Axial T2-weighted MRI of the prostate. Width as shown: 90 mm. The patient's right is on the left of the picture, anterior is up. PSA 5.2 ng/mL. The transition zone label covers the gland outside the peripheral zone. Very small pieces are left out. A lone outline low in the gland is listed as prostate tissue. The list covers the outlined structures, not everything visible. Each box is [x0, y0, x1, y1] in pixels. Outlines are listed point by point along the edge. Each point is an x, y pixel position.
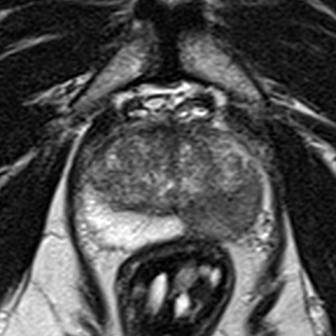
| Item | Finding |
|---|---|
| Peripheral zone | outline 224,137 245,148 264,181 252,233 223,243 169,241 139,250 96,245 79,207 84,171 98,181 113,210 168,215 211,203 228,188 231,152 |
| Transition zone (TZ) | box [86, 117, 231, 215] |
| Gland size | 49 x 36 mm (transverse x anteroposterior) |